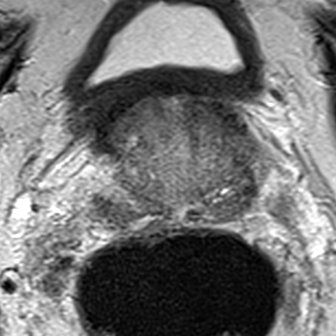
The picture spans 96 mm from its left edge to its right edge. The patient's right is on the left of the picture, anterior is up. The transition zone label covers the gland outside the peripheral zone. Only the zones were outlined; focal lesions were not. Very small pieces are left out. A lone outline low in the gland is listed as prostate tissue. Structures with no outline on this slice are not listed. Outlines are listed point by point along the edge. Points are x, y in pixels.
- Axial T2W image from a prostate MRI.
- This slice is at the base.
- The transition zone is at outline (168, 93) (232, 113) (254, 141) (252, 168) (191, 201) (166, 201) (134, 185) (121, 167) (116, 127) (139, 103).